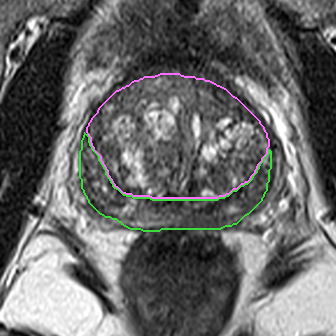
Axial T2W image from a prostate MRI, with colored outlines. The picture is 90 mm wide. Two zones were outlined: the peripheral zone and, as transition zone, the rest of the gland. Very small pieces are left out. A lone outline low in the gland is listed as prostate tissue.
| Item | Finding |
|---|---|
| Green | peripheral zone |
| Magenta | transition zone |
This slice is at the mid-gland.